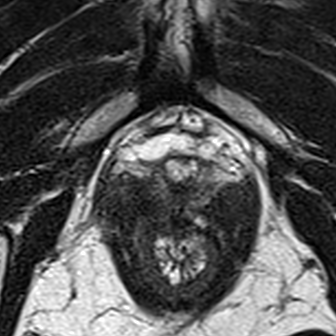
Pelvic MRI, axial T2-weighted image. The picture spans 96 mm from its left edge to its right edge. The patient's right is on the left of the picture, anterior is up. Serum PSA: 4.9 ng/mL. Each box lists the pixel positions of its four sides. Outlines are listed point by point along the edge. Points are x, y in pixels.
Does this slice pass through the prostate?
This slice does not pass through the prostate. The slice lies below the apex of the gland.